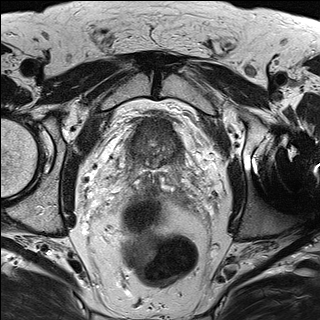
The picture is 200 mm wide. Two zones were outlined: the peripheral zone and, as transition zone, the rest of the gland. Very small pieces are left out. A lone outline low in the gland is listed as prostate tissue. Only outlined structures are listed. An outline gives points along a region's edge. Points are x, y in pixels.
Findings: Axial T2W image from a prostate MRI. The slice passes through the prostate at the base. The transition zone is at outline (150, 119) (169, 123) (179, 142) (175, 157) (158, 167) (145, 165) (133, 146) (135, 129).